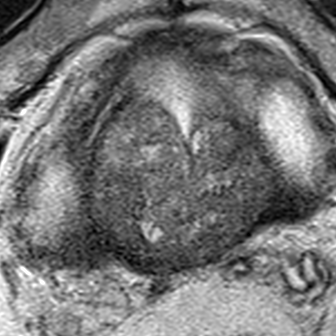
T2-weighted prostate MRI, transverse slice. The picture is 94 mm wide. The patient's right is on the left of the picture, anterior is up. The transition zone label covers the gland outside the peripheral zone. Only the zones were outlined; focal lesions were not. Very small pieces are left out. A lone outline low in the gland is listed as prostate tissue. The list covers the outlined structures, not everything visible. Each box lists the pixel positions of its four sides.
- The slice passes through the prostate at the base.
- Position of the transition zone: box left=97, top=104, right=265, bottom=261.